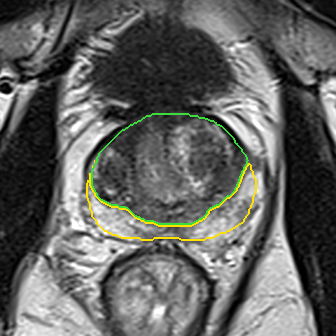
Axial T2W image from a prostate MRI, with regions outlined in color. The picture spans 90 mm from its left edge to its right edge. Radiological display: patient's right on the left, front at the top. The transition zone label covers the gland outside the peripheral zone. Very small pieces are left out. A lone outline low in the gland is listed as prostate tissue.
Outlines: Outlined in yellow: the peripheral zone. Green: the transition zone.
The peripheral zone has higher T2 signal than the transition zone.